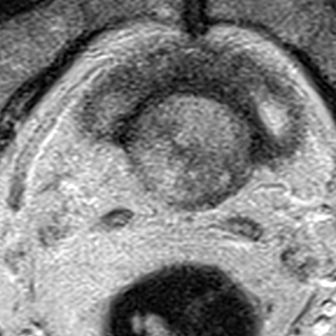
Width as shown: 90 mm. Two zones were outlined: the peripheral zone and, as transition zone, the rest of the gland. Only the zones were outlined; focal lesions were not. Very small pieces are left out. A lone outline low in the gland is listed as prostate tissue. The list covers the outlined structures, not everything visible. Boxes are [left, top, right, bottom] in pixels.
Prostate MRI, axial T2-weighted image. The transition zone is at box [126, 90, 259, 211].